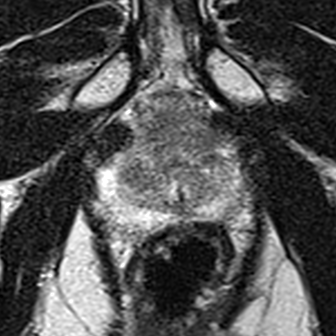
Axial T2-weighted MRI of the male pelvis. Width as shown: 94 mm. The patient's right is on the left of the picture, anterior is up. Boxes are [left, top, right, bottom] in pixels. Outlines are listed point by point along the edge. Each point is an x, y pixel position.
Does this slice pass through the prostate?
Yes.
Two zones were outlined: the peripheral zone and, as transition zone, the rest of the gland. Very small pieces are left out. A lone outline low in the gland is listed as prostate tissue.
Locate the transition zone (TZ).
Box [124, 111, 220, 210].
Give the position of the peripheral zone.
Outline 212,132 231,142 238,163 238,194 222,214 211,219 177,221 159,230 132,230 107,210 97,192 97,175 102,165 118,154 124,154 124,187 137,205 148,210 186,210 206,200 220,177 220,153.
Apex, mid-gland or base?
Apex.